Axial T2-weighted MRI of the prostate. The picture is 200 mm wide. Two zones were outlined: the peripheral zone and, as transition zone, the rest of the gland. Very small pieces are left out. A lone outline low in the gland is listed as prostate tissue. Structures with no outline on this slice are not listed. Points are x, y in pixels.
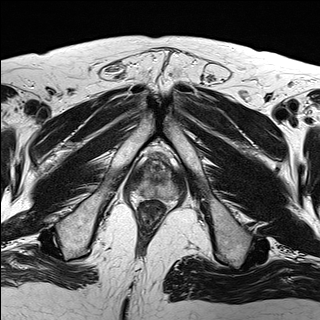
Findings: Level: apex. Peripheral zone (PZ): (168, 191). Position of the transition zone: (157, 179). The peripheral zone is hyperintense to the transition zone.